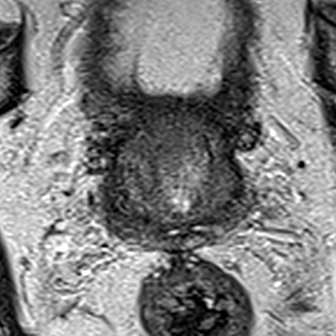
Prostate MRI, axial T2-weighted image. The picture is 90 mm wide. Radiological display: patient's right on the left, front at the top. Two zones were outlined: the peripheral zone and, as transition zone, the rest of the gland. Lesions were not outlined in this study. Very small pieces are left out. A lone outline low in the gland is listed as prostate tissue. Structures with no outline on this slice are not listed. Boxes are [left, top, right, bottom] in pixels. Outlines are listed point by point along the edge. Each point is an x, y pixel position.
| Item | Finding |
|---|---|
| Peripheral zone (PZ) | outline 241,171 242,197 235,212 211,231 177,243 151,240 131,231 121,222 111,200 112,192 128,207 160,222 180,226 200,224 215,219 228,208 |
| Transition zone | box [111, 110, 239, 226] |
| Gland size | 35 x 36 mm (transverse x anteroposterior) |